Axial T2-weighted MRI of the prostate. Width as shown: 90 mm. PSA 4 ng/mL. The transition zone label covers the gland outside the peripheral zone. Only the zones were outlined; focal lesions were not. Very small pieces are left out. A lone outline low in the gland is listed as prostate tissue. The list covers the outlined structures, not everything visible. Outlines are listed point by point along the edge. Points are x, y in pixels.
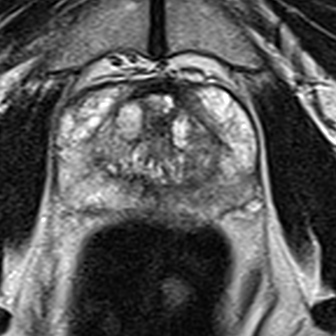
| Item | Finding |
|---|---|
| Level | mid-gland |
| Peripheral zone | outline 110,84 126,84 128,89 96,137 96,158 105,173 153,189 203,185 212,176 224,146 221,139 196,119 184,96 190,85 217,87 242,103 259,139 261,180 250,202 223,215 163,213 152,208 109,208 90,213 64,203 54,173 61,113 82,92 |
| Transition zone (TZ) | outline 132,81 189,84 188,104 225,146 204,186 136,188 102,172 95,136 |
| Transition zone share | about 40% of the gland's area |
| Peripheral zone signal | hyperintense to the transition zone |